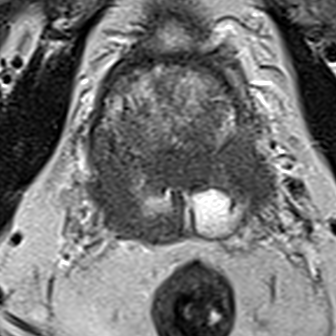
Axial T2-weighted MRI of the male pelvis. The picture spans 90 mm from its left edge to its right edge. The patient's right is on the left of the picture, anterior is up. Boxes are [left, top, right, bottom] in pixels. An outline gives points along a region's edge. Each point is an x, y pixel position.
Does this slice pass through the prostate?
Yes.
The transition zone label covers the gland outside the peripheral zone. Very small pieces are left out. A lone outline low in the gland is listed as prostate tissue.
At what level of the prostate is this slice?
Base.
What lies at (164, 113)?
The transition zone.
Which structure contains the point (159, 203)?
The peripheral zone.